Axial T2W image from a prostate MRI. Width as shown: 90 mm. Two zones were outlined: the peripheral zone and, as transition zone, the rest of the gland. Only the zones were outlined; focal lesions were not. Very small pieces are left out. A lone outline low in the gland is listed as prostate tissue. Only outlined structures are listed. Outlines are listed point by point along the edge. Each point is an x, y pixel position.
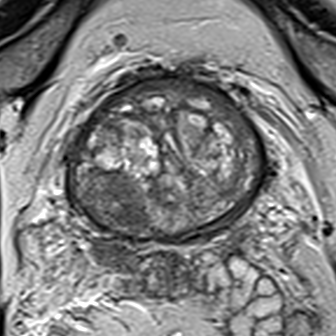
Position of the transition zone (TZ): outline 171,75 211,84 244,111 263,151 263,176 248,207 198,233 120,236 92,221 72,195 74,142 117,94.